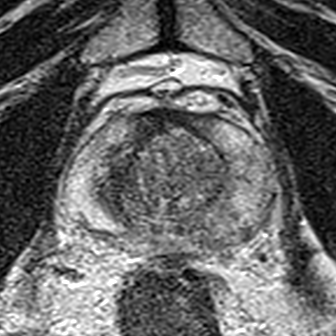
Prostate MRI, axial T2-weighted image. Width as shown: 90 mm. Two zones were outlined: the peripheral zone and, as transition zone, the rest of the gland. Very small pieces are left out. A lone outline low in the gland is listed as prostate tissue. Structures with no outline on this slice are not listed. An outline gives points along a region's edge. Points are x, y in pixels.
- This slice is at the mid-gland.
- Position of the peripheral zone (PZ): outline 145,110 221,117 262,151 272,199 246,242 191,256 134,254 69,215 64,180 72,157 103,124, with a gap at outline 156,122 184,124 210,140 226,175 199,214 150,236 102,207 94,162.
- Transition zone: outline 156,122 184,124 210,140 226,175 199,214 150,236 102,207 94,162.
- The gland measures 55 mm transverse by 39 mm anteroposterior on this slice.
- The peripheral zone has higher T2 signal than the transition zone.